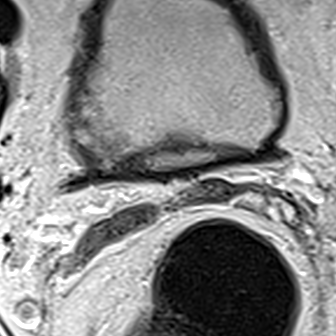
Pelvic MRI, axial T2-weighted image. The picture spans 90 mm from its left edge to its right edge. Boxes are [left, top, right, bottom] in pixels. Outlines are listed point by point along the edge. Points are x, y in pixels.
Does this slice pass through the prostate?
No. The slice is superior to the prostate base.